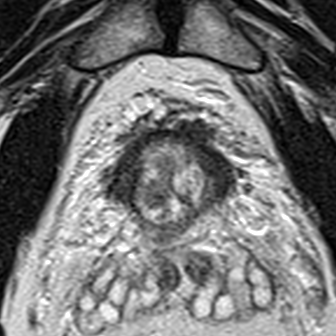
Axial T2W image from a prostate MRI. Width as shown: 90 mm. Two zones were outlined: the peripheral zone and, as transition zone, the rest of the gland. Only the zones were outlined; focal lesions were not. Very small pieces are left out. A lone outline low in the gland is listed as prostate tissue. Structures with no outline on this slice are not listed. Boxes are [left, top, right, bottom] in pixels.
Transition zone: box [122, 132, 215, 223].